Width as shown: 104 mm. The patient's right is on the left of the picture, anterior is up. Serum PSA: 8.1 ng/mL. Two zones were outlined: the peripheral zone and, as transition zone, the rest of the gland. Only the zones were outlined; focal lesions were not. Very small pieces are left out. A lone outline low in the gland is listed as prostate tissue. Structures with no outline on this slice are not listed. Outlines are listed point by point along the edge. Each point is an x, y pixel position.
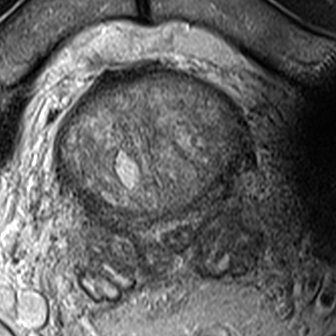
Prostate MRI, axial T2-weighted image. Position of the transition zone (TZ): outline (143, 70) (176, 70) (218, 88) (240, 120) (240, 147) (220, 182) (172, 219) (129, 221) (100, 209) (59, 160) (65, 126) (88, 96).